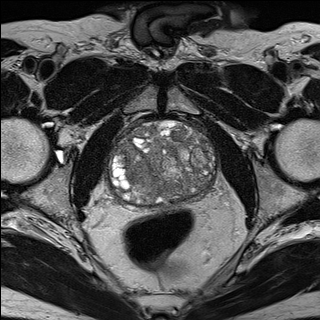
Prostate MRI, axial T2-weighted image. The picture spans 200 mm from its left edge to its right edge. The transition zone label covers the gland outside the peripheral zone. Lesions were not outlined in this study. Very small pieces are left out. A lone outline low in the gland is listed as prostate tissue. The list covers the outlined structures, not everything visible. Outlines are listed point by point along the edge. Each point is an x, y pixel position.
Position of the peripheral zone: outline 215,168 217,168 216,178 212,186 203,198 196,202 189,203 180,207 153,211 130,211 122,207 119,202 114,199 111,195 107,180 107,174 109,181 113,189 127,203 134,205 152,205 178,201 199,193 206,187 212,179 215,172. The transition zone is at outline 166,117 195,127 211,142 217,155 215,176 200,194 179,202 128,205 108,182 109,154 135,124. The gland measures 69 mm transverse by 58 mm anteroposterior on this slice.